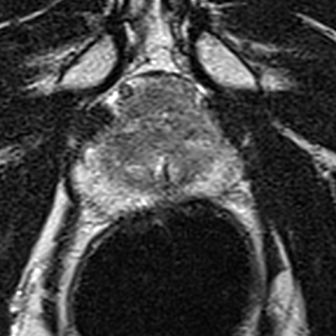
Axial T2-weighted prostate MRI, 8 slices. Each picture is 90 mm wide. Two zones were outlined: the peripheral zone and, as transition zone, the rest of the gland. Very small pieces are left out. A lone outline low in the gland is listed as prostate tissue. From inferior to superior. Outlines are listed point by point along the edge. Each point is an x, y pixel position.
Picture 1, apex. Position of the transition zone: outline 148,89 182,95 223,138 209,168 166,196 125,185 96,146 106,121.
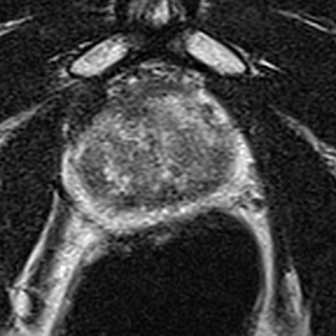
Picture 2, apex. Position of the transition zone: outline 146,83 178,85 218,107 234,129 234,163 222,185 196,199 119,209 88,192 74,145 105,104.
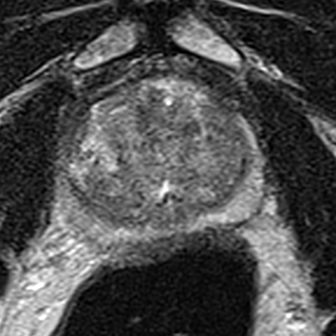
Picture 3, mid-gland. The transition zone is at outline 156,78 200,88 239,113 248,175 224,204 179,225 109,223 74,196 62,172 67,147 97,102.
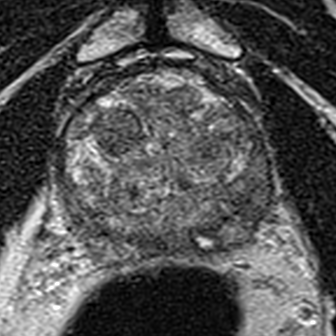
Picture 4, mid-gland. Transition zone: outline 148,76 187,78 216,93 258,147 244,197 218,223 165,239 120,239 72,204 60,161 76,122 100,95.
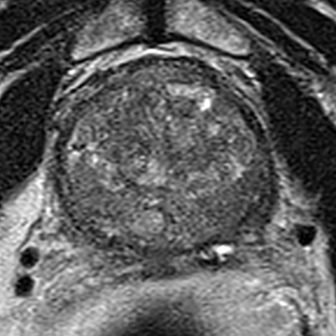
Picture 5. The transition zone is at outline 150,76 196,81 246,119 265,160 265,197 255,225 227,244 128,265 94,253 74,234 55,183 85,107.
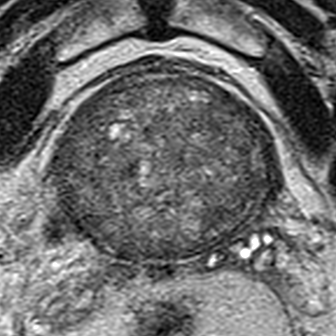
Picture 6. Position of the transition zone: outline 143,80 210,89 261,144 266,178 258,202 232,232 194,252 152,256 104,242 63,182 66,140 83,112.
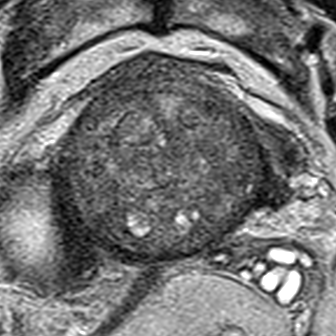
Picture 7, base. Transition zone: outline 145,85 185,85 214,97 255,150 250,201 227,232 190,251 139,253 103,239 71,191 69,150 81,124 105,100.
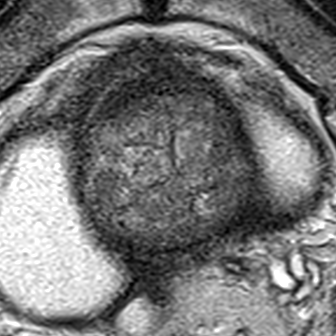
Picture 8, base. Position of the transition zone: outline 167,95 221,113 246,183 214,233 155,248 101,226 84,168 108,122.
At its widest the gland measures about 56 mm transverse by 50 mm anteroposterior. About 90% of the outlined gland is transition zone. The peripheral zone accounts for about 10% of the outlined gland volume.